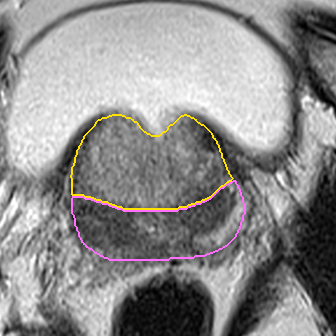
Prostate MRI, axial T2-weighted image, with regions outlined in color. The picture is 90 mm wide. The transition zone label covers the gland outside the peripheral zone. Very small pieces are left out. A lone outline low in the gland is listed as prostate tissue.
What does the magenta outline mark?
The peripheral zone.
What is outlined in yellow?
The transition zone.
This slice is at the base. The gland measures 48 mm transverse by 39 mm anteroposterior on this slice. The transition zone makes up about 55% of the gland's cross-section.